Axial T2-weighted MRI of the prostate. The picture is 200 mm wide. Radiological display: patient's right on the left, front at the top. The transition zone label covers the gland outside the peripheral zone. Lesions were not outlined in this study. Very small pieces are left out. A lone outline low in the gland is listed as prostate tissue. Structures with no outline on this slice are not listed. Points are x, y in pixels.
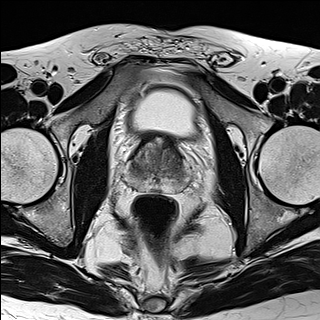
Findings: The peripheral zone (PZ) is at (155, 183). Transition zone (TZ): (153, 159). About 60% of the gland's area here is transition zone. The peripheral zone is hyperintense to the transition zone.